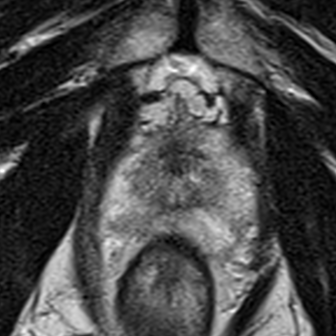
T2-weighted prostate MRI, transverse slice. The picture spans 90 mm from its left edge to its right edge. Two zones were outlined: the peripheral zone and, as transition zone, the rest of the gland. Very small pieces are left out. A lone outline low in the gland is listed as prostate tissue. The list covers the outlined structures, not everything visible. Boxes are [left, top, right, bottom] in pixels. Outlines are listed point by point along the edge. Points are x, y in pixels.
Findings: Peripheral zone: outline 187,126 228,130 245,149 259,184 252,230 226,249 206,249 169,231 119,237 108,223 105,197 119,164 146,140 147,158 133,179 144,195 163,205 194,205 215,196 212,166 180,141. Transition zone (TZ): box [133, 128, 217, 205]. The gland measures 41 mm transverse by 33 mm anteroposterior on this slice. The peripheral zone has higher T2 signal than the transition zone.